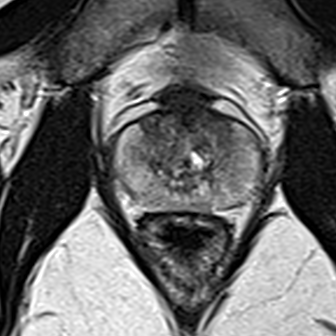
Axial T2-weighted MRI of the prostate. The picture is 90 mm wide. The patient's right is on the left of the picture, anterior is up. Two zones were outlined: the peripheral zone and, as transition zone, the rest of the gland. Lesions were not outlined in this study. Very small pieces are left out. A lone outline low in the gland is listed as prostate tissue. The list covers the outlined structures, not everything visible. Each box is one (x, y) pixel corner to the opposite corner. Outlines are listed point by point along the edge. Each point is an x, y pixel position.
The slice passes through the prostate at the mid-gland. The peripheral zone (PZ) is at outline 133,124 142,127 149,168 172,189 187,191 217,182 233,162 234,126 246,131 259,149 259,180 244,198 214,208 144,201 123,183 114,160 121,134. Position of the transition zone (TZ): box (138, 112) to (237, 191). The peripheral zone has higher T2 signal than the transition zone.